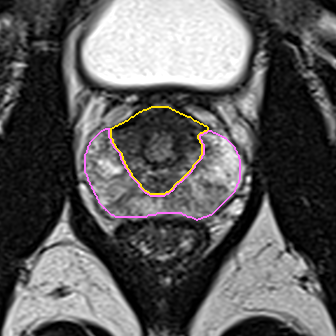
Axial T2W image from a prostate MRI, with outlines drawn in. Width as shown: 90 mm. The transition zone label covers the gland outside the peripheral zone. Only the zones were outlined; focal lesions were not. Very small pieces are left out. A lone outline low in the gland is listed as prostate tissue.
Outlined in magenta: the peripheral zone (PZ). Yellow: the transition zone.
Level: mid-gland. On this slice the prostate is 42 mm wide and 31 mm front to back. The peripheral zone has higher T2 signal than the transition zone.